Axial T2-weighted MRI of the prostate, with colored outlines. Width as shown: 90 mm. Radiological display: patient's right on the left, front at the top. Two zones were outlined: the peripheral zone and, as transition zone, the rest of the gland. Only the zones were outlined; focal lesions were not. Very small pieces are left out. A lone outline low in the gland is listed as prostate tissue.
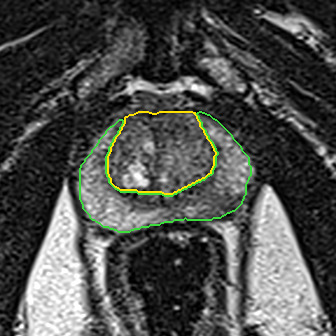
Outlines: Green: the peripheral zone (PZ). The yellow line outlines the transition zone (TZ).
The gland measures 46 mm transverse by 33 mm anteroposterior on this slice. The transition zone makes up about 45% of the gland's cross-section.